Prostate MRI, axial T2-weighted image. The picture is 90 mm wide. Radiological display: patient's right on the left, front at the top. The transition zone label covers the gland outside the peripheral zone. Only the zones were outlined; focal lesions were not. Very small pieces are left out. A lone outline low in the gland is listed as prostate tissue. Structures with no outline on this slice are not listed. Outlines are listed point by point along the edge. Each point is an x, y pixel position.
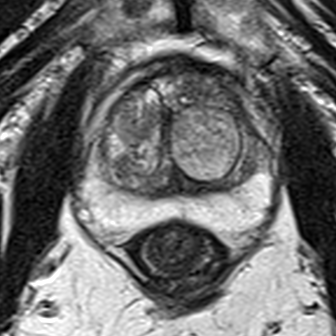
- Position of the peripheral zone: outline 100,129 98,150 103,167 123,184 152,194 180,196 225,189 245,180 264,161 268,151 275,200 266,221 242,238 225,238 174,219 129,236 101,231 91,223 79,198 84,162.
- Transition zone: outline 181,69 224,74 253,93 267,120 267,158 247,181 203,195 128,188 99,161 102,119 137,84.
- The gland measures 53 mm transverse by 45 mm anteroposterior on this slice.
- The peripheral zone is hyperintense to the transition zone.